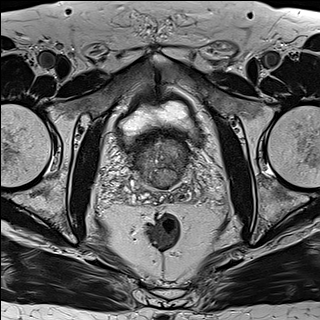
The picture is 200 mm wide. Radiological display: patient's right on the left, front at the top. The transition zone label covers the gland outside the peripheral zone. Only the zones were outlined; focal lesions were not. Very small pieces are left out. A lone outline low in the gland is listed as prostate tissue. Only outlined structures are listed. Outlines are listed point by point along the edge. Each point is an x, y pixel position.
Axial T2-weighted MRI of the prostate. The slice passes through the prostate at the base. Transition zone: outline (162, 132) (181, 139) (189, 155) (181, 177) (171, 186) (160, 188) (141, 175) (136, 155) (147, 139).